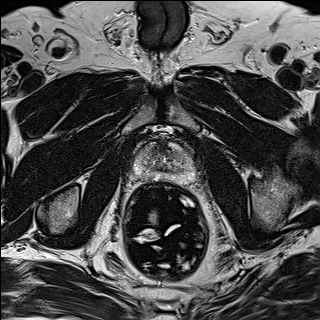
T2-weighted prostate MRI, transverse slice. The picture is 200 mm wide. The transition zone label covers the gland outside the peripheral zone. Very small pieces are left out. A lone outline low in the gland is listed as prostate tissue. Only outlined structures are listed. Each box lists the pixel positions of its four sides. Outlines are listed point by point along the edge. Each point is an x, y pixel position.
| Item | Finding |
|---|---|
| Peripheral zone (PZ) | outline (151, 142) (154, 142) (154, 145) (143, 157) (143, 164) (146, 168) (153, 171) (163, 172) (173, 175) (181, 173) (185, 169) (185, 163) (181, 155) (168, 144) (168, 142) (174, 142) (184, 148) (193, 160) (195, 167) (193, 177) (187, 182) (174, 182) (164, 179) (146, 179) (140, 177) (134, 169) (133, 159) (135, 154) (143, 146) |
| Transition zone (TZ) | box left=143, top=142, right=185, bottom=175 |
| Peripheral zone signal | hyperintense to the transition zone |